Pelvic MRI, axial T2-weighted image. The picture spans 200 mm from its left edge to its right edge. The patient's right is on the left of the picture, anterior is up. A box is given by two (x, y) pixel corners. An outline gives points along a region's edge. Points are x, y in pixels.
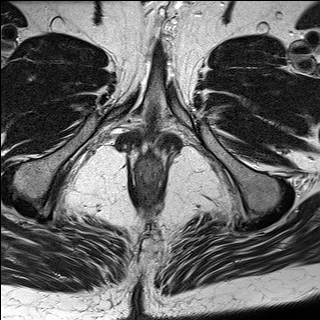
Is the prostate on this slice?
The prostate is not on this slice. The slice lies below the apex of the gland.